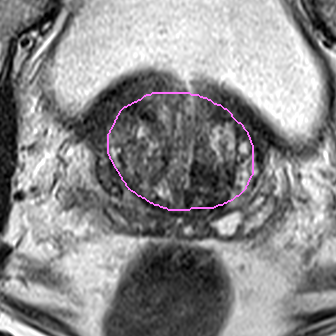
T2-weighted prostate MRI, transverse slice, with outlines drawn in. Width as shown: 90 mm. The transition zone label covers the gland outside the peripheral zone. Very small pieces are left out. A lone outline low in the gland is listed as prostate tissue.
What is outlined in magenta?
The transition zone (TZ).